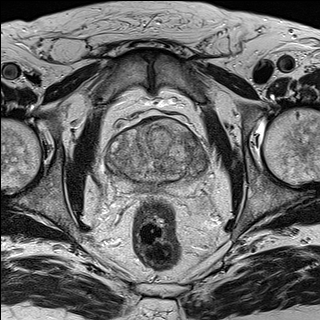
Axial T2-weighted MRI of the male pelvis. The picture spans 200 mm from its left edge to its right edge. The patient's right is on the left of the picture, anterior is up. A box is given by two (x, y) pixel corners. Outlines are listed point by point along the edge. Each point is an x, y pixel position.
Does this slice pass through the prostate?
Yes.
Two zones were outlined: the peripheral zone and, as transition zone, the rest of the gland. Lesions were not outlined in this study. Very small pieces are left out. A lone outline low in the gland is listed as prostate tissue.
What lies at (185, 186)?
The peripheral zone.
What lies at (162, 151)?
The transition zone (TZ).
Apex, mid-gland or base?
Mid-gland.